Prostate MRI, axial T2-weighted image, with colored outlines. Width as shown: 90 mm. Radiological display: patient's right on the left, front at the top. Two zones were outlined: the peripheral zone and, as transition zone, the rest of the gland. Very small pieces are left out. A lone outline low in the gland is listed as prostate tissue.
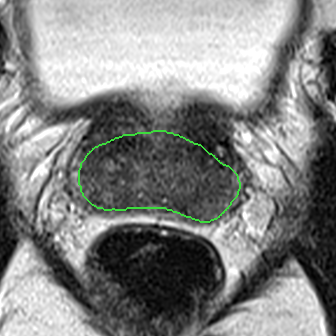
Outlines: Green: the transition zone (TZ).
Level: base.